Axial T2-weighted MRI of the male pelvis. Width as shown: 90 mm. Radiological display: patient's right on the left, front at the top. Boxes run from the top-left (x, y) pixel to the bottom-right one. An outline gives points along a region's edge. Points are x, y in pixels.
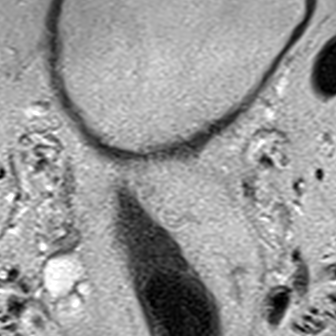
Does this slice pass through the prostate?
This slice does not pass through the prostate. The slice is superior to the prostate base.